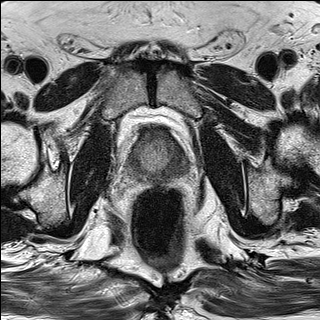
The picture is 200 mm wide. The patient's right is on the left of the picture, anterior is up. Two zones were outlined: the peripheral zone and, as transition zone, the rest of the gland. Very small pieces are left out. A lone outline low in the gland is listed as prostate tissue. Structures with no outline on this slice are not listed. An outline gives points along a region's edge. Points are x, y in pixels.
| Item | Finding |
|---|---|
| Study | T2-weighted prostate MRI, transverse slice |
| Peripheral zone | outline 172,138 187,159 189,165 188,172 184,176 166,183 151,184 134,182 128,175 128,160 133,149 137,153 140,166 143,169 159,171 168,163 172,154 |
| Transition zone (TZ) | outline 155,128 172,137 173,152 162,170 147,171 140,167 133,148 144,131 |